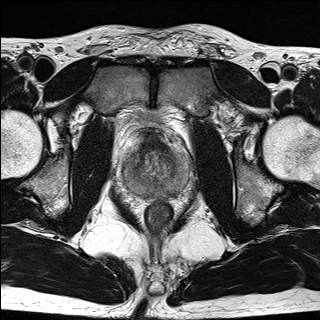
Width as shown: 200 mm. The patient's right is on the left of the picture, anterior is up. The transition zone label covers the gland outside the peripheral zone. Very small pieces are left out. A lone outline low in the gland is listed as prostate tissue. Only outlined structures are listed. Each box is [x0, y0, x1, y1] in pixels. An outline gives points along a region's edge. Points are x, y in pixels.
Findings: T2-weighted prostate MRI, transverse slice. Position of the peripheral zone (PZ): outline 168,144 179,146 187,152 191,162 189,182 180,193 170,199 142,199 133,194 123,176 123,163 128,152 134,149 132,160 134,176 145,184 161,185 171,177 174,168 174,160. The transition zone (TZ) is at box [132, 139, 174, 185]. On this slice the prostate is 43 mm wide and 38 mm front to back. The transition zone makes up about 50% of the gland's cross-section.